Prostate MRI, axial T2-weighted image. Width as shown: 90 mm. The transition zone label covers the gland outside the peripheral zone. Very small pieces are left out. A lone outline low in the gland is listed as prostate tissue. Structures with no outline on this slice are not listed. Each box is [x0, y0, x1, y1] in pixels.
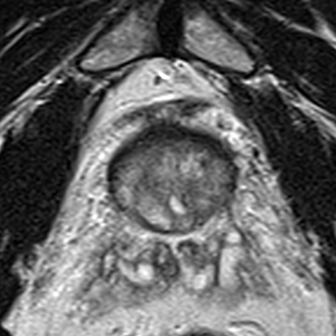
Position of the transition zone (TZ): box [110, 125, 234, 230].